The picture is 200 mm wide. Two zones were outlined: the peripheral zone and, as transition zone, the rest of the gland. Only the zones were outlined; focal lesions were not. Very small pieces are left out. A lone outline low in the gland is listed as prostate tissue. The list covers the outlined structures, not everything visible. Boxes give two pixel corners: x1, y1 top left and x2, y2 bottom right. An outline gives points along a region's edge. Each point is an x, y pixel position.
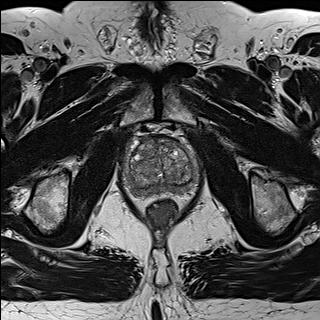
Prostate MRI, axial T2-weighted image. The peripheral zone (PZ) is at outline 177,141 190,148 197,158 199,164 199,175 195,184 189,190 181,194 162,194 154,196 143,196 133,192 128,186 124,175 124,156 125,153 130,152 131,153 127,158 129,161 128,167 138,187 141,189 147,189 156,184 173,184 179,186 184,186 191,181 192,173 191,160 185,150. The transition zone is at box x1=127 y1=136 x2=192 y2=189. The gland measures 47 mm transverse by 38 mm anteroposterior on this slice. The transition zone makes up about 75% of the gland's cross-section.